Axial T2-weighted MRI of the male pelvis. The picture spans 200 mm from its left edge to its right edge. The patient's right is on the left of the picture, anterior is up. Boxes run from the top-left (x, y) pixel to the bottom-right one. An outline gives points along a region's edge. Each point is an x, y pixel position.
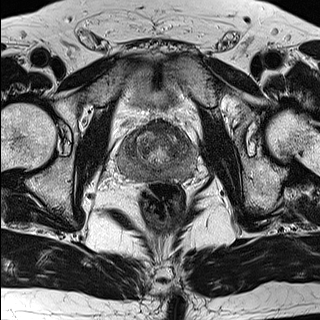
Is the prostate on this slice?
Yes.
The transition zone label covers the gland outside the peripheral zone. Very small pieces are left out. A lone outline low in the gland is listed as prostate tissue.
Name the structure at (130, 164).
The peripheral zone (PZ).
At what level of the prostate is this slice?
Mid-gland.
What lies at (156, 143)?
The transition zone (TZ).